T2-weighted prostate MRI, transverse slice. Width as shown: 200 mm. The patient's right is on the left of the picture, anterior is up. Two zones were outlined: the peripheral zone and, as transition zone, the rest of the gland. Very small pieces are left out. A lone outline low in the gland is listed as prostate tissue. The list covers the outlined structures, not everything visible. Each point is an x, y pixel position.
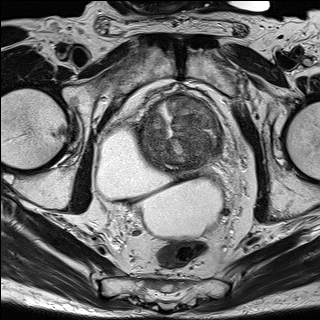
The transition zone is at (181, 132).